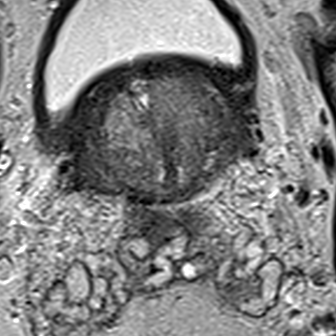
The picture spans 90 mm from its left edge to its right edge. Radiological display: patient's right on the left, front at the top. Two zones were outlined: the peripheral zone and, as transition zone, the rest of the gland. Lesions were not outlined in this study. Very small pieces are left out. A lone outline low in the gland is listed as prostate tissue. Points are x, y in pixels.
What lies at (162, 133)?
The transition zone (TZ).
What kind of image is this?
Axial T2W image from a prostate MRI.